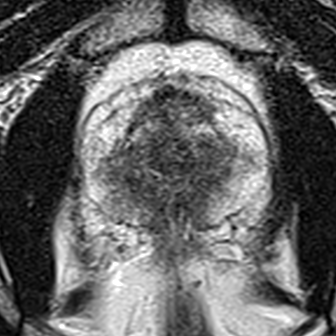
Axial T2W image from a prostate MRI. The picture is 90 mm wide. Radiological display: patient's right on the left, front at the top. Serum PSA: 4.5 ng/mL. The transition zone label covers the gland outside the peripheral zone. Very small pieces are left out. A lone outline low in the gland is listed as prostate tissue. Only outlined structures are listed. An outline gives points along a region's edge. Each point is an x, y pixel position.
The peripheral zone is at outline 189,90 219,94 254,112 270,146 263,185 239,213 213,225 133,225 107,213 86,185 83,155 100,123 144,99 123,148 132,186 152,199 185,202 216,184 226,157 223,133 211,109. Transition zone: outline 168,88 201,95 228,145 218,186 186,204 138,196 121,163 128,120. The peripheral zone has higher T2 signal than the transition zone.